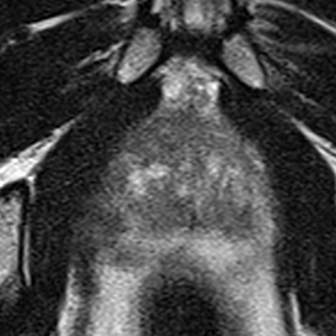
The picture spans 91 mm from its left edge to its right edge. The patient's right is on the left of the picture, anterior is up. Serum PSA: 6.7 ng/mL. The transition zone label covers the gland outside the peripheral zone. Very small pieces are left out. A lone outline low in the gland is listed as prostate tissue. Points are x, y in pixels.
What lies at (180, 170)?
The prostate.
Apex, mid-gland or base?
Apex.
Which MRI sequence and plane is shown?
Axial T2-weighted MRI of the prostate.